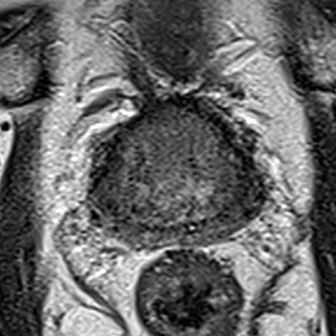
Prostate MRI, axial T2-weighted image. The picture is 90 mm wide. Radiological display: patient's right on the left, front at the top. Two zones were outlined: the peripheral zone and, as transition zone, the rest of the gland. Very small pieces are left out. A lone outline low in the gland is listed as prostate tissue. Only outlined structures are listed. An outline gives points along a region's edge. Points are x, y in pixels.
Findings: The slice passes through the prostate at the mid-gland. The peripheral zone is at outline 252,164 267,175 267,193 263,204 239,231 206,247 139,247 127,243 113,235 100,222 86,192 94,190 97,208 107,221 130,227 138,233 166,233 228,215 246,199 251,190 249,169. Position of the transition zone: outline 177,101 199,105 239,140 251,159 249,195 229,215 178,231 137,233 106,221 94,190 111,150 144,115. The gland measures 49 mm transverse by 39 mm anteroposterior on this slice.